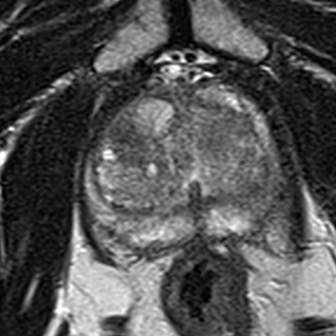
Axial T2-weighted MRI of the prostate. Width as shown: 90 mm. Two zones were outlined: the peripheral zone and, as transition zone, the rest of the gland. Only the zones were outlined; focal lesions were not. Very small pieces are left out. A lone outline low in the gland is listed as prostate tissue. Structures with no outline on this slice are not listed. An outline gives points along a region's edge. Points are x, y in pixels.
Peripheral zone: outline 194,88 231,88 266,117 278,151 273,202 257,223 231,235 186,240 167,247 145,247 124,240 105,226 91,207 86,189 91,164 100,198 111,207 130,212 201,198 227,200 253,191 261,183 266,167 254,129 225,105 194,100. The transition zone is at outline 168,87 226,105 254,128 267,167 254,191 134,213 100,199 90,159 103,133 136,100.